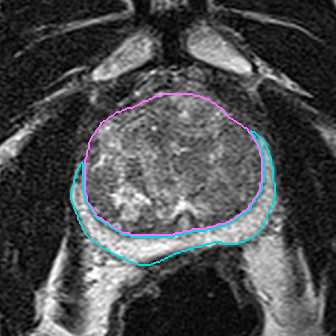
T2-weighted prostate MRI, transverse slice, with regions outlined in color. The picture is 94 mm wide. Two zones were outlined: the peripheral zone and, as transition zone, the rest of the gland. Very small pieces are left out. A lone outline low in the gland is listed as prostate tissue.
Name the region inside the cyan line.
The peripheral zone.
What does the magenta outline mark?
The transition zone.
About 75% of the gland's area here is transition zone. The peripheral zone is hyperintense to the transition zone.